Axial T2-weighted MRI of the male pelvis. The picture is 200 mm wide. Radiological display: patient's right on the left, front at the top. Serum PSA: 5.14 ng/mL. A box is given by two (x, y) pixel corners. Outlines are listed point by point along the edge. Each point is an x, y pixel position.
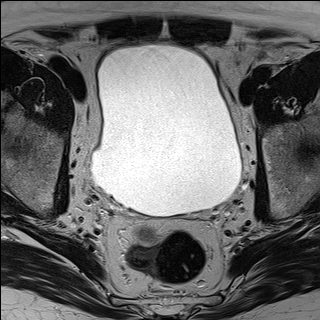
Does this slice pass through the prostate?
The prostate is not on this slice. The slice is superior to the prostate base.